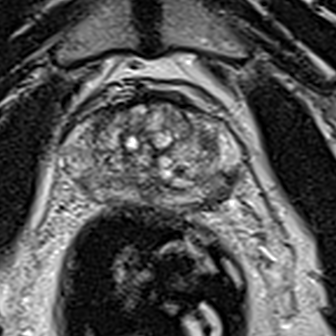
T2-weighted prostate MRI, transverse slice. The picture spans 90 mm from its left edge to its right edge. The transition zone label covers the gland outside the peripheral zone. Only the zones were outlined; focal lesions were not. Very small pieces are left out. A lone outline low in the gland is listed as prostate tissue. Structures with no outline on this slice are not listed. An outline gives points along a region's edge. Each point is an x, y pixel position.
Findings: This slice is at the mid-gland. The peripheral zone is at outline 96,116 100,120 89,137 89,160 107,181 147,195 178,193 201,184 222,159 220,141 211,126 227,128 234,138 241,156 238,177 227,195 200,207 156,207 94,197 75,180 66,154 75,131. Transition zone: outline 147,100 219,131 224,160 203,186 146,197 90,168 87,136 98,119. The gland measures 47 mm transverse by 28 mm anteroposterior on this slice.